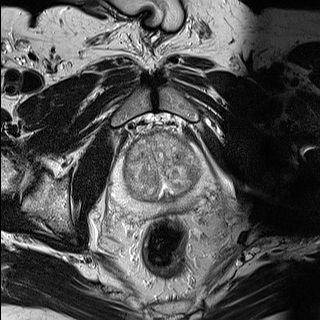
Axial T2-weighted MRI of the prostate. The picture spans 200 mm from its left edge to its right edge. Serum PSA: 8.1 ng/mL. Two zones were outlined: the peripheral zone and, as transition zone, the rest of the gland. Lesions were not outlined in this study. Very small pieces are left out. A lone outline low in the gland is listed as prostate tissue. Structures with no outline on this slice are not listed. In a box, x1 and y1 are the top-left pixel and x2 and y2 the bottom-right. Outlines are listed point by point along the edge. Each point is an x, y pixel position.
Findings: Peripheral zone (PZ): outline 188,142 203,155 214,179 212,189 200,202 185,212 171,213 151,218 137,216 125,210 115,201 111,190 112,174 118,157 126,151 128,153 124,160 125,182 130,192 136,198 152,201 166,200 189,189 201,175 203,169 196,153. Transition zone: box x1=124 y1=132 x2=203 y2=201. The gland measures 64 mm transverse by 54 mm anteroposterior on this slice. The transition zone makes up about 65% of the gland's cross-section.